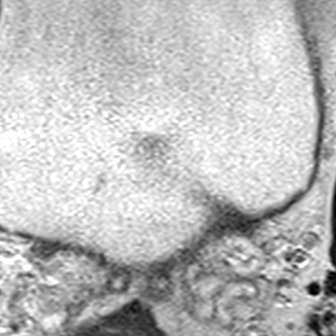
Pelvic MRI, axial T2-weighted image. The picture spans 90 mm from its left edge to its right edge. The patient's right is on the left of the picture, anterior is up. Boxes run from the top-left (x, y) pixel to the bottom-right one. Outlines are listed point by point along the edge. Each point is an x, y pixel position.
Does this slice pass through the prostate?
The prostate is not on this slice. The slice lies above the base of the gland.